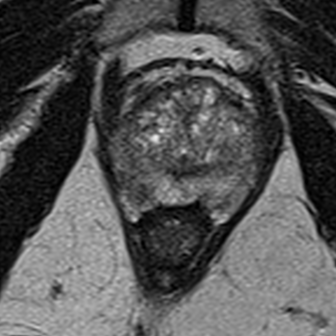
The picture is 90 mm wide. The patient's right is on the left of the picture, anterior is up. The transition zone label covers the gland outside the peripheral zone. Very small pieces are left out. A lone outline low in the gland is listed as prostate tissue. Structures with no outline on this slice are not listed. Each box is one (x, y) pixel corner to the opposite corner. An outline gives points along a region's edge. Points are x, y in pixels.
- T2-weighted prostate MRI, transverse slice.
- Peripheral zone: outline 248,117 253,133 253,155 241,181 224,198 205,205 173,202 146,207 123,191 113,167 113,145 124,126 134,152 157,170 168,174 196,174 211,170 227,157.
- The transition zone is at box (125, 86) to (246, 174).
- The gland measures 38 mm transverse by 33 mm anteroposterior on this slice.